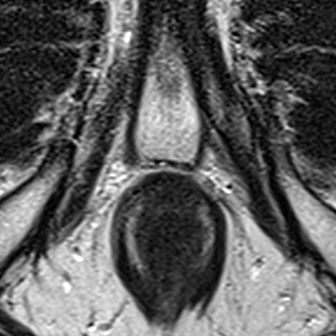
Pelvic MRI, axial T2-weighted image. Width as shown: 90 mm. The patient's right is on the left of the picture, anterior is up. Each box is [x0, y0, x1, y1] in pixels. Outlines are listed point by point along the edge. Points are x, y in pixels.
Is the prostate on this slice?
No. The slice is inferior to the prostate apex.